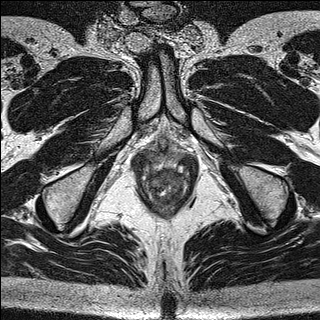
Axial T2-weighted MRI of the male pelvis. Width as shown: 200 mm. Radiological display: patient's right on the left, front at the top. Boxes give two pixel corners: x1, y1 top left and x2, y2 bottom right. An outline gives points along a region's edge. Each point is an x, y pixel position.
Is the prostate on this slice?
No. The slice is inferior to the prostate apex.